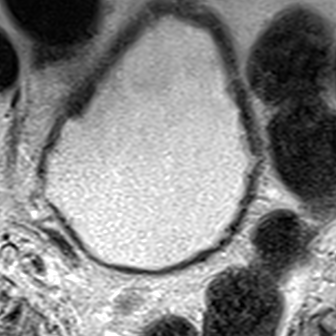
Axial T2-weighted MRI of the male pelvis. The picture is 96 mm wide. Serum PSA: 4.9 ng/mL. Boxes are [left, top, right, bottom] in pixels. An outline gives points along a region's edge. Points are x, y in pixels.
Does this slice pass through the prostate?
The prostate is not on this slice. The slice is superior to the prostate base.